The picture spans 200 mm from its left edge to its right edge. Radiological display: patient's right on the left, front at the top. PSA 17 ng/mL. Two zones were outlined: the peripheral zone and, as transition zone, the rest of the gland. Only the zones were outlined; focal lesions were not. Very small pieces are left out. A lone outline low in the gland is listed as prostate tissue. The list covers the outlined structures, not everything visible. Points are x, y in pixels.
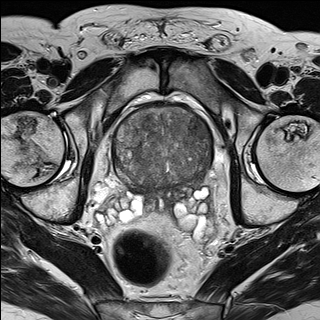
{"study": "Axial T2W image from a prostate MRI", "peripheral zone (PZ)": "(119, 170)", "transition zone (TZ)": "(161, 146)"}